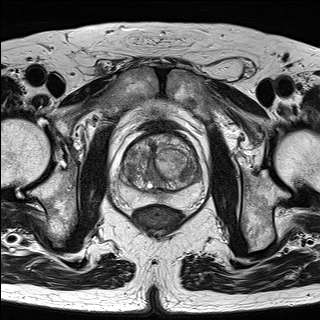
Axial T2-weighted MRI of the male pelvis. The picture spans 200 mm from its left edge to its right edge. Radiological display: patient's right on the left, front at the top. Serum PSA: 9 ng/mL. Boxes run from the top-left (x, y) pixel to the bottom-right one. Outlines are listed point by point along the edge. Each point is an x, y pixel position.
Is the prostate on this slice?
Yes.
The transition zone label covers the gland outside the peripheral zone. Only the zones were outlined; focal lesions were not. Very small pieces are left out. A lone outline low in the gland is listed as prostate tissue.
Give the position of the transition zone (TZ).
Outline 161,130 184,137 199,158 197,179 176,192 139,189 122,172 127,147 140,136.
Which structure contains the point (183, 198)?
The peripheral zone (PZ).
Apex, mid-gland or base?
Mid-gland.